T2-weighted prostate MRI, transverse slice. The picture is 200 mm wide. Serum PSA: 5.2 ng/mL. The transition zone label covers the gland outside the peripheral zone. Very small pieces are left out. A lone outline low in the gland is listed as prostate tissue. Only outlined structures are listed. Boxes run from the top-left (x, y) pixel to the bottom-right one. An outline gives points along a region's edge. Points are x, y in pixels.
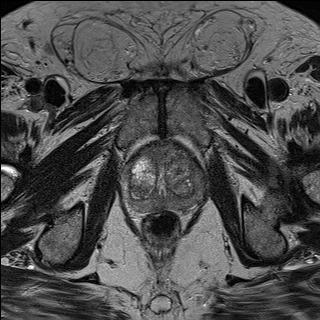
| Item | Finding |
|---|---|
| Peripheral zone (PZ) | outline 141,150 133,164 130,175 130,194 136,201 142,202 150,197 164,195 175,195 179,197 191,196 197,189 197,183 188,160 188,155 199,166 204,178 203,195 198,205 187,210 173,210 168,207 164,207 162,209 150,212 139,212 131,208 126,201 121,185 121,178 127,165 |
| Transition zone (TZ) | box (130, 142) to (197, 202) |
| Gland size | 52 x 44 mm (transverse x anteroposterior) |
| Transition zone share | about 70% of the gland's area |